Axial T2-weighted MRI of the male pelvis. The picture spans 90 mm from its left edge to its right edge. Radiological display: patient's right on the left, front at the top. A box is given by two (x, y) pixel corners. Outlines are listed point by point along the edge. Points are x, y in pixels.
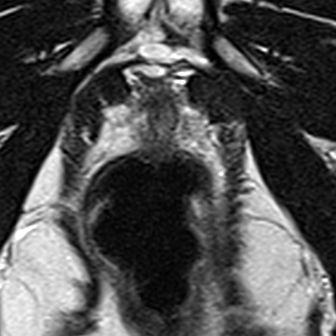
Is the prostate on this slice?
The prostate is not on this slice. The slice is inferior to the prostate apex.